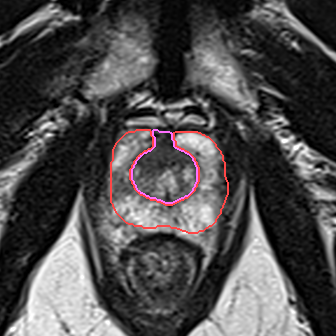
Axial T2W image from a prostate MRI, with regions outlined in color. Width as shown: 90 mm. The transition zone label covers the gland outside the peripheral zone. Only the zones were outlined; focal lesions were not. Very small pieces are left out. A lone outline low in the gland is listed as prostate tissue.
- Red: the peripheral zone (PZ).
- The magenta line outlines the transition zone (TZ).
This slice is at the apex. The transition zone makes up about 30% of the gland's cross-section. The peripheral zone is hyperintense to the transition zone.